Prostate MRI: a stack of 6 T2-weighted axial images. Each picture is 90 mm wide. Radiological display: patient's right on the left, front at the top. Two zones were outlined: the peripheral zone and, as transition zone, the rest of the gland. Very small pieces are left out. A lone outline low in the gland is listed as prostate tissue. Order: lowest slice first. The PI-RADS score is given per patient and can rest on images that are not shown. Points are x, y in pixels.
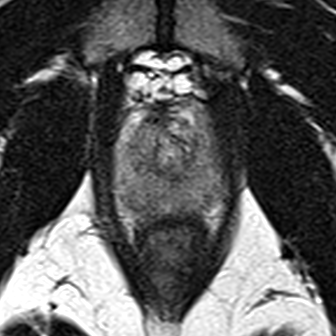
Picture 1, apex. Peripheral zone: (199, 189).
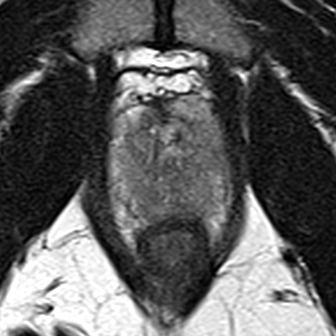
Picture 2, apex. Peripheral zone: (202, 192).
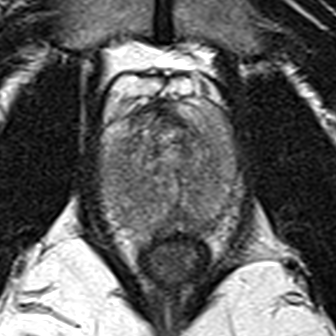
Picture 3, mid-gland. Peripheral zone: (209, 211).
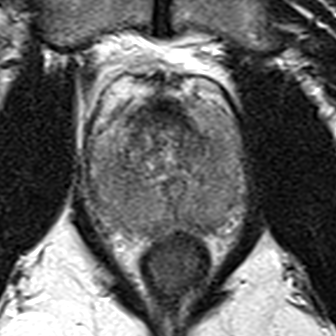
Picture 4, mid-gland. Peripheral zone: (136, 211).
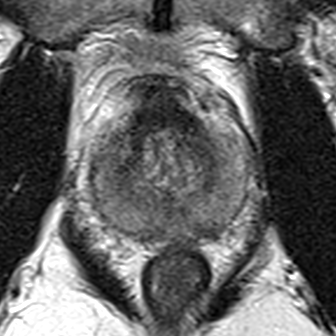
Picture 5. Position of the peripheral zone: (225, 192).
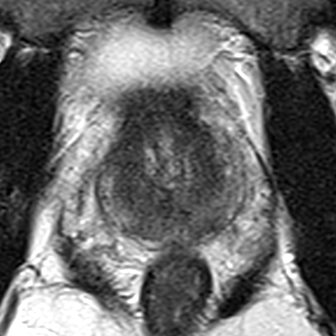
Picture 6. The peripheral zone is at (216, 219).
- At its widest the gland measures about 42 mm transverse by 39 mm anteroposterior.
- The transition zone accounts for about 40% of the outlined gland volume.
- The peripheral zone accounts for about 60% of the outlined gland volume.
- PI-RADS 2: clinically significant cancer unlikely.